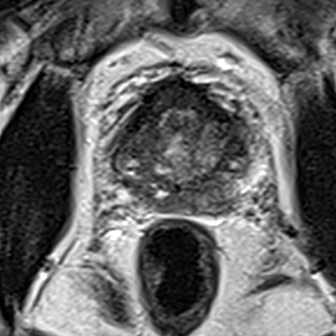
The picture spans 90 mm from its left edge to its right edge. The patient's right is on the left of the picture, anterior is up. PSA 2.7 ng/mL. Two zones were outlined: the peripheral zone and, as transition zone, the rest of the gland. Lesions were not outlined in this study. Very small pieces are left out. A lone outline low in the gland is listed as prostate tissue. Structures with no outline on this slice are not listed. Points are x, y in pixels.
Axial T2-weighted MRI of the prostate. This slice is at the mid-gland. The peripheral zone (PZ) is at (252, 136). Transition zone: (183, 146). On this slice the prostate is 45 mm wide and 35 mm front to back. The peripheral zone is hyperintense to the transition zone.